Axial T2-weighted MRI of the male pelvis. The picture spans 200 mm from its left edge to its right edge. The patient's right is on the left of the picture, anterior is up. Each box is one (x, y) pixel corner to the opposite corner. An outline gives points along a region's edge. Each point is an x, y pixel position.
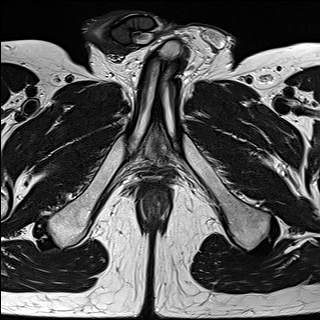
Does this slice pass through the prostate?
This slice does not pass through the prostate. The slice is inferior to the prostate apex.